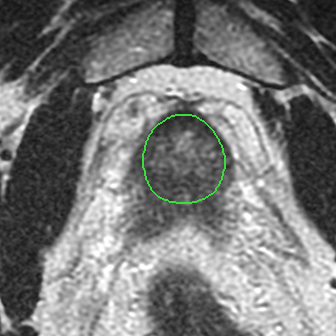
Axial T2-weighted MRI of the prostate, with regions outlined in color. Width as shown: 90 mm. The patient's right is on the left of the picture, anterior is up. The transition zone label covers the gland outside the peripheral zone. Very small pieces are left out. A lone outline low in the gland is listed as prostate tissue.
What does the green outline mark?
The transition zone.